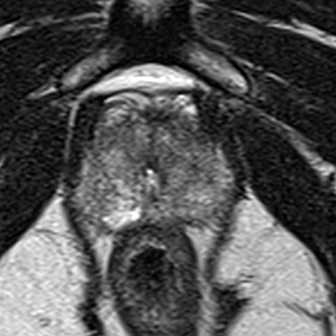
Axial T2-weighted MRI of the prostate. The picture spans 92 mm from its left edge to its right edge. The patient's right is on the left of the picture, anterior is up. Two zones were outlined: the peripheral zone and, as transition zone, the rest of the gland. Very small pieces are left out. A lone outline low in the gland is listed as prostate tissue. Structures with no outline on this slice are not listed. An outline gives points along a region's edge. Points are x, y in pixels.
The slice passes through the prostate at the apex. Outlined prostate tissue: outline (148, 117) (179, 124) (196, 143) (201, 161) (186, 172) (156, 162) (129, 172) (109, 169) (103, 144) (111, 132).